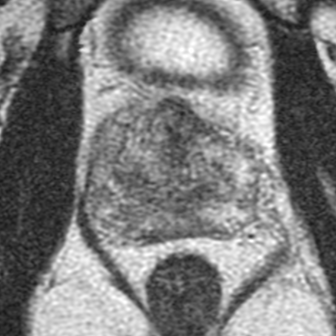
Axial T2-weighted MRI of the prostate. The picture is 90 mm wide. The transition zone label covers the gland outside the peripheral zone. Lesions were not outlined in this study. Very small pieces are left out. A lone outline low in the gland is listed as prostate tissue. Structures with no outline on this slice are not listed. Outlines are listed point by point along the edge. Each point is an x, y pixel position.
Position of the peripheral zone: outline 121,107 130,111 132,121 117,159 117,174 138,200 171,212 192,213 201,208 215,193 222,174 215,148 215,124 220,123 244,136 260,158 263,172 257,217 229,237 186,237 137,247 104,241 86,208 86,182 97,129. Transition zone (TZ): outline 159,94 217,121 220,187 193,214 144,205 116,175 131,121 125,107. The transition zone makes up about 45% of the gland's cross-section.